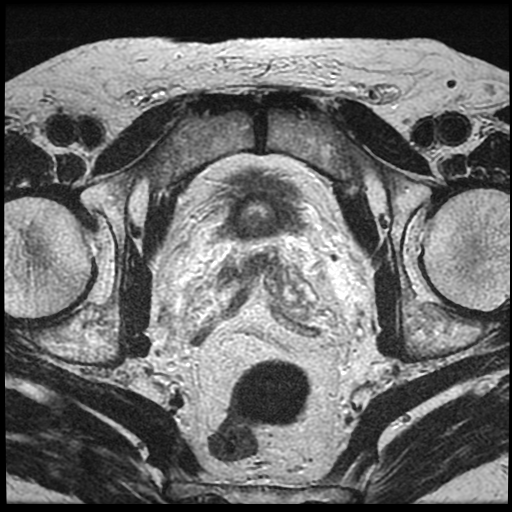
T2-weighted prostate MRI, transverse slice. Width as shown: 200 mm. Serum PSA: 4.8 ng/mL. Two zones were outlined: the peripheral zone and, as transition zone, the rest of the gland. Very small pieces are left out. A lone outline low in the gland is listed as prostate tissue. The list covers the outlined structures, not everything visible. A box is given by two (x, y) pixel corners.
Level: base. Position of the transition zone: box (241, 202)-(275, 232).